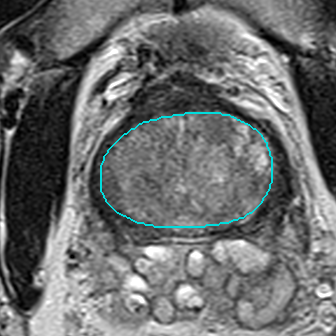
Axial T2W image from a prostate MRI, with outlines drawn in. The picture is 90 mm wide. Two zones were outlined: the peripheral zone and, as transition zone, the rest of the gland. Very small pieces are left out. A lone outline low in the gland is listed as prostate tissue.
Cyan: the transition zone.
The slice passes through the prostate at the base.